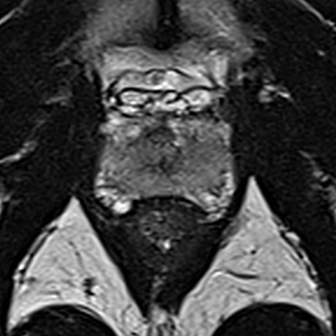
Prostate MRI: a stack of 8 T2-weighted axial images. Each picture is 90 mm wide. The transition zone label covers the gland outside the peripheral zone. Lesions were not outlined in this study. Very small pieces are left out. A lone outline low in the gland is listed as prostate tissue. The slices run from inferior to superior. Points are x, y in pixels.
Picture 1, apex. Position of the peripheral zone (PZ): (206, 159).
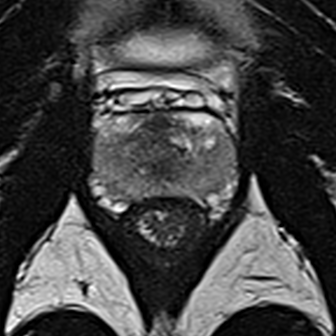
Picture 2, apex. Peripheral zone (PZ): (211, 160).
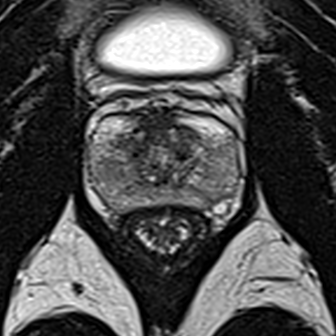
Picture 3, mid-gland. Peripheral zone (PZ): (216, 174).
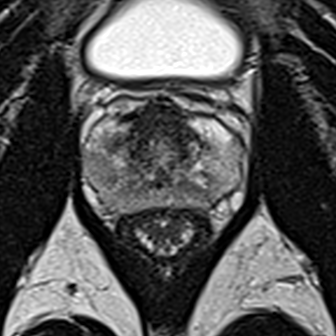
Picture 4, mid-gland. The peripheral zone (PZ) is at (217, 172).
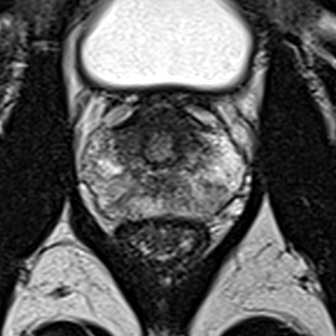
Picture 5, mid-gland. Peripheral zone (PZ): (215, 177).
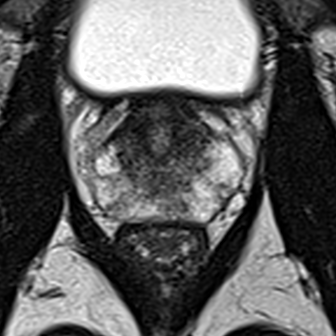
Picture 6, mid-gland. Peripheral zone (PZ): (198, 198).
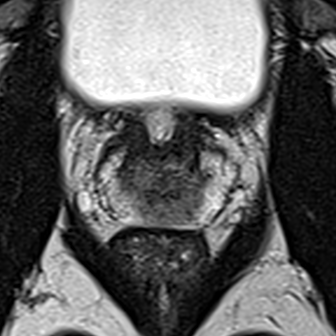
Picture 7, base. The peripheral zone (PZ) is at (214, 175).
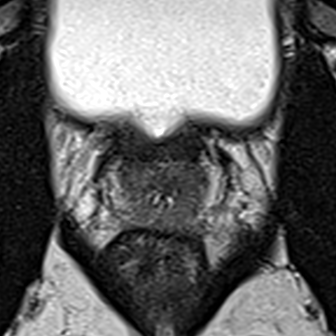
Picture 8, base. Position of the transition zone (TZ): (149, 192).
Summary: At its widest the gland measures about 42 mm transverse by 31 mm anteroposterior. The transition zone accounts for about 40% of the outlined gland volume. About 60% of the outlined gland is peripheral zone.